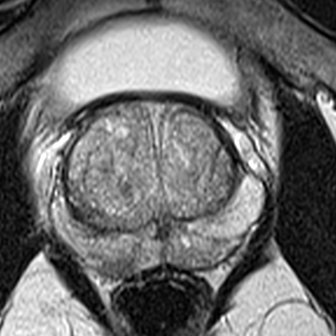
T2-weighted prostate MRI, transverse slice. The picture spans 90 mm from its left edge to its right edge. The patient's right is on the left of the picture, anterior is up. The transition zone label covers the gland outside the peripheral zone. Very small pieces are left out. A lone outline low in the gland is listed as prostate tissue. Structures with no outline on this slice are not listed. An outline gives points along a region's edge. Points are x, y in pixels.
Level: mid-gland. Position of the peripheral zone: outline (247, 170) (265, 185) (265, 204) (234, 252) (215, 266) (159, 264) (132, 275) (106, 275) (73, 249) (48, 214) (61, 174) (71, 213) (94, 229) (128, 231) (156, 219) (194, 219) (221, 210). The transition zone (TZ) is at outline (128, 103) (187, 105) (211, 119) (246, 169) (222, 210) (129, 231) (93, 229) (71, 214) (62, 162) (95, 115). On this slice the prostate is 59 mm wide and 46 mm front to back. The transition zone makes up about 65% of the gland's cross-section.